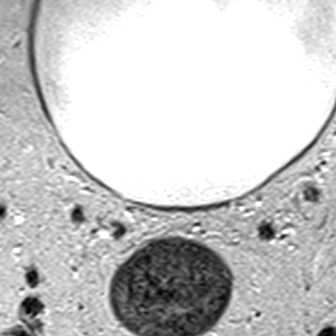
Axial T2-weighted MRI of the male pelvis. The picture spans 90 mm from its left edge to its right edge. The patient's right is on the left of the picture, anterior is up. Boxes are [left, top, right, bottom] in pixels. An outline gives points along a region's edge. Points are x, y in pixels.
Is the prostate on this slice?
No. The slice is superior to the prostate base.